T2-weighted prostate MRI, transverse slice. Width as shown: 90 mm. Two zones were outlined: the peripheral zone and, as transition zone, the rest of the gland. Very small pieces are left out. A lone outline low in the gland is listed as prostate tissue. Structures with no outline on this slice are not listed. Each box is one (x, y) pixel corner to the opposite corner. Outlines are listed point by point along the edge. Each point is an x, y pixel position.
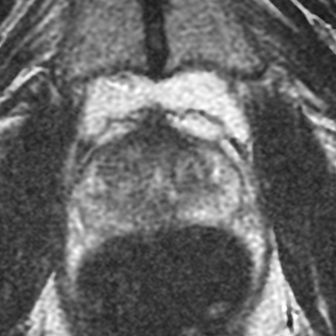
{"level": "mid-gland", "peripheral zone": "outline 191,139 226,155 240,169 243,201 234,217 119,233 100,230 84,220 80,182 83,167 98,153 106,185 131,210 166,210 195,201 206,189 206,177 189,153", "transition zone": "box (100, 131) to (206, 210)", "peripheral zone signal": "hyperintense to the transition zone"}